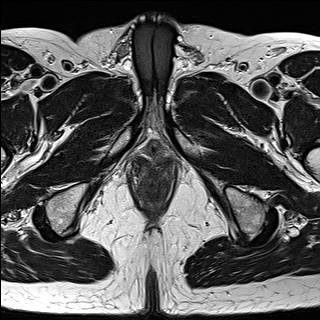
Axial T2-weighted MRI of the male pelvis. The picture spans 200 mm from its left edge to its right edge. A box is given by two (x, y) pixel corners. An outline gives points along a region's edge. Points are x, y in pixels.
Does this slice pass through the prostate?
No. The slice is inferior to the prostate apex.